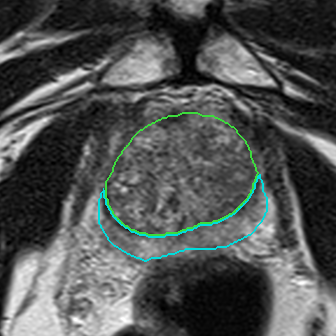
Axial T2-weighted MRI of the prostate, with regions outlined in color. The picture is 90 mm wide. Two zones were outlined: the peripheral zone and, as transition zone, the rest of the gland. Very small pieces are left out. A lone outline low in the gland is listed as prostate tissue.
The cyan line outlines the peripheral zone (PZ). The green line outlines the transition zone.
The gland measures 46 mm transverse by 40 mm anteroposterior on this slice.